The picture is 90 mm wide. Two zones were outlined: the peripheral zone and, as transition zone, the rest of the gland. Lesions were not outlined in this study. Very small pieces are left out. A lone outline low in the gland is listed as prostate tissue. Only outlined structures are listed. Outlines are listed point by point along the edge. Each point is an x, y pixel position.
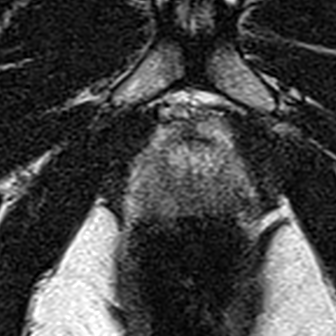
Prostate MRI, axial T2-weighted image. The slice passes through the prostate at the apex. The peripheral zone (PZ) is at outline 207,115 237,140 244,202 214,217 144,208 131,192 142,143 155,127, with a gap at outline 178,137 216,144 225,153 220,177 184,201 155,172 155,157. The transition zone (TZ) is at outline 178,137 216,144 225,153 220,177 184,201 155,172 155,157. The transition zone makes up about 35% of the gland's cross-section.